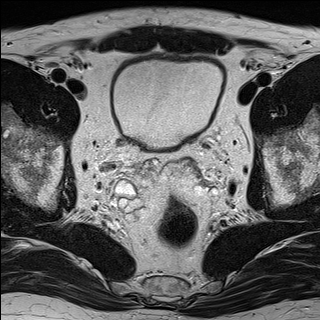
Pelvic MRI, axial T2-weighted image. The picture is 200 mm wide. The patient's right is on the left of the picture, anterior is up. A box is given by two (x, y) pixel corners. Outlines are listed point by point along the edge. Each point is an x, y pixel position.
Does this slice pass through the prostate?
No. The slice lies above the base of the gland.